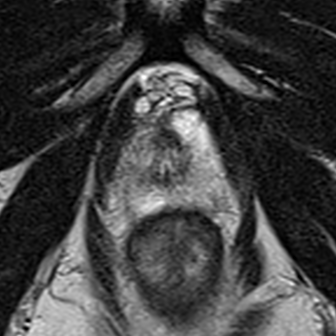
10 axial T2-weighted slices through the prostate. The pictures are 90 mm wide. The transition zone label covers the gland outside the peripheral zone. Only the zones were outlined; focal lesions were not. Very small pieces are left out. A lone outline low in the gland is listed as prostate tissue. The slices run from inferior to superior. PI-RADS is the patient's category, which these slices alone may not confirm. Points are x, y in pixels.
Picture 1, apex. Position of the peripheral zone: (201, 178).
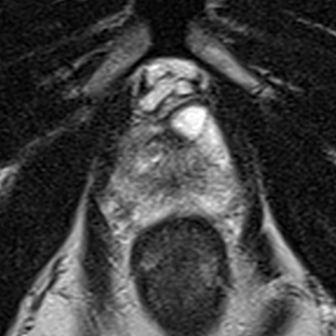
Picture 2, apex. Peripheral zone: (196, 125).
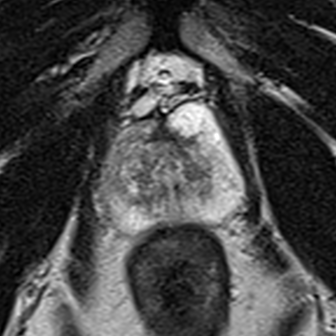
Picture 3, mid-gland. Position of the peripheral zone: (194, 124).
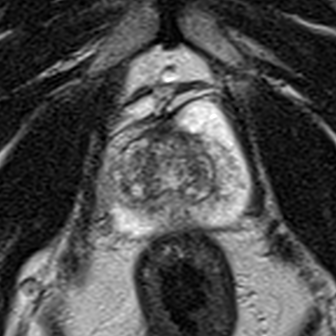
Picture 4, mid-gland. The peripheral zone is at (231, 189).
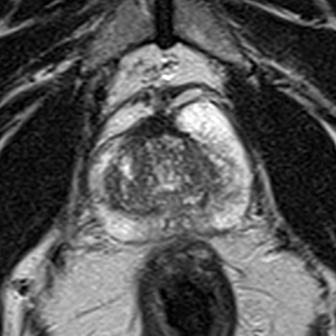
Picture 5, mid-gland. Peripheral zone: (232, 174).
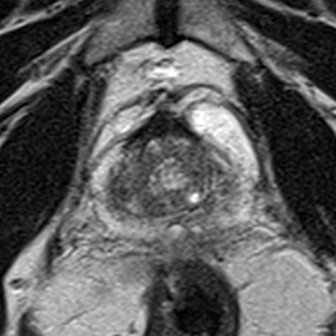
Picture 6, mid-gland. The peripheral zone is at (216, 129).
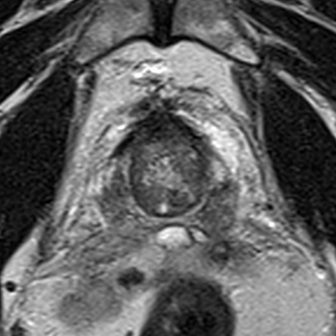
Picture 7, mid-gland. The peripheral zone is at (216, 197).
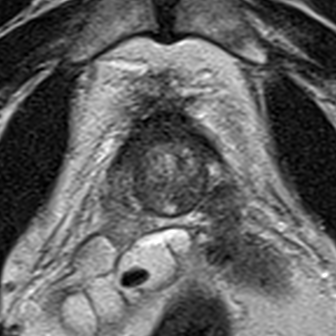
Picture 8, base. The peripheral zone is at (127, 199).
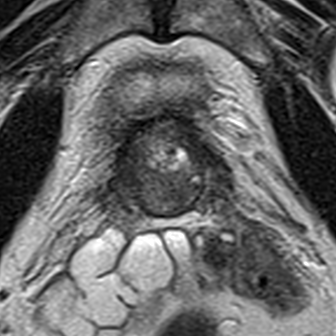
Picture 9, base. The transition zone is at (166, 165).
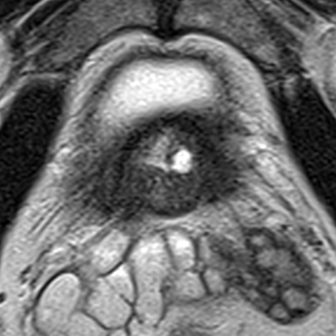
Picture 10, base. Position of the transition zone: (170, 170).
At its widest the gland measures about 44 mm transverse by 38 mm anteroposterior. The transition zone accounts for about 50% of the outlined gland volume. The peripheral zone accounts for about 50% of the outlined gland volume. PI-RADS 3: equivocal for clinically significant cancer.